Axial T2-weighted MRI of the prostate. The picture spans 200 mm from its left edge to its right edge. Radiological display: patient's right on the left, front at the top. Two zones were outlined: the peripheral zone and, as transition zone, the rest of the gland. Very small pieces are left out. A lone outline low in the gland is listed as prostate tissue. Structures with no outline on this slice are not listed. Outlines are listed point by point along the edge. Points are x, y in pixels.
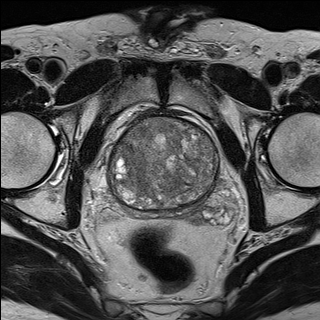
- Position of the transition zone: outline 148,115 181,118 197,127 212,144 216,153 214,179 197,199 172,209 149,210 123,203 112,189 108,177 110,154 125,128.